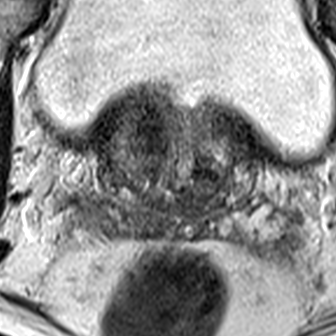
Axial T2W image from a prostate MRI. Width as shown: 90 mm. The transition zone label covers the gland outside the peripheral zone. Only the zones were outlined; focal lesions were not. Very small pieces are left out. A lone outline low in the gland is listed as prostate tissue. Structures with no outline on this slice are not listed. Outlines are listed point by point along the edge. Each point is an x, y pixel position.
Level: base. Position of the transition zone (TZ): outline 152,102 184,116 202,106 237,117 246,164 229,194 163,204 119,179 112,132 129,109.